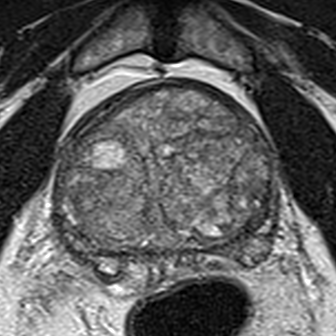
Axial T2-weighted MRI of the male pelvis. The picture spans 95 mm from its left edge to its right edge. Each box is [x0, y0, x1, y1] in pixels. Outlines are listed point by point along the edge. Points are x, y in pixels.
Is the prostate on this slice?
Yes.
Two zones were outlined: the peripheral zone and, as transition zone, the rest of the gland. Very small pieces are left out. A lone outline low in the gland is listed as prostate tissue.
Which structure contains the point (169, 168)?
The transition zone.